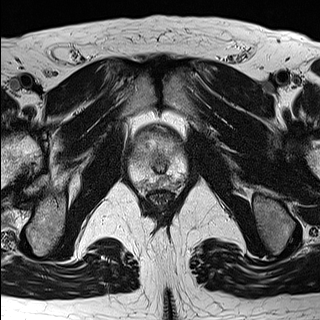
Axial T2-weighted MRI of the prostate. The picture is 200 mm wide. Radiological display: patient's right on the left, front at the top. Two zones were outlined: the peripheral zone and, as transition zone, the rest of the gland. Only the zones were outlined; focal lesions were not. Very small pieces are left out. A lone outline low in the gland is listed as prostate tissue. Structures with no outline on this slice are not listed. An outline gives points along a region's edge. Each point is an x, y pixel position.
Peripheral zone: outline 183,147 187,154 189,173 182,186 174,189 155,189 145,192 140,190 129,178 127,171 128,158 140,159 157,174 159,174 166,170 176,151. The transition zone (TZ) is at outline 155,126 176,132 184,146 160,175 139,159 128,158 137,133. The gland measures 39 mm transverse by 41 mm anteroposterior on this slice. The transition zone makes up about 50% of the gland's cross-section. The peripheral zone is hyperintense to the transition zone.